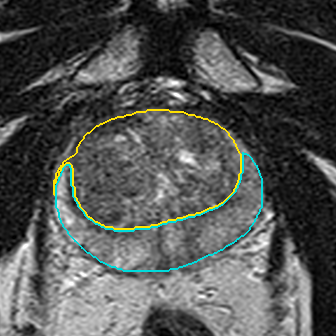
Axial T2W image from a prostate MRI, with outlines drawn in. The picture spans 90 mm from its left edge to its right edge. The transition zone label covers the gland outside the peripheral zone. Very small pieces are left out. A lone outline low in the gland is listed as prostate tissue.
Cyan: the peripheral zone. Yellow: the transition zone.
On this slice the prostate is 56 mm wide and 44 mm front to back. About 60% of the gland's area here is transition zone.